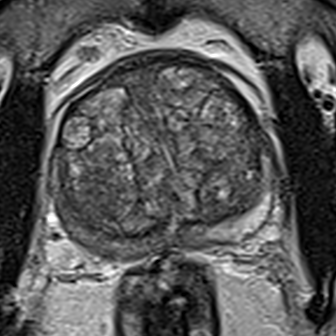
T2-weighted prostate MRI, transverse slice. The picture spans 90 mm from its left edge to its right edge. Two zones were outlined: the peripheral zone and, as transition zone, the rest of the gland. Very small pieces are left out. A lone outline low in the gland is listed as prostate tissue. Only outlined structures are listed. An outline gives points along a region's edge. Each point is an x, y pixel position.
Findings: The peripheral zone is at outline (54, 169) (60, 190) (70, 207) (92, 229) (122, 238) (140, 236) (168, 224) (203, 222) (214, 217) (238, 215) (260, 205) (267, 188) (273, 207) (265, 227) (244, 238) (233, 241) (188, 241) (151, 250) (141, 257) (108, 257) (89, 250) (67, 230) (60, 216) (60, 205) (53, 184). Position of the transition zone (TZ): outline (147, 53) (195, 58) (234, 87) (267, 148) (262, 206) (124, 239) (91, 230) (69, 208) (52, 167) (69, 110) (107, 72). On this slice the prostate is 59 mm wide and 54 mm front to back.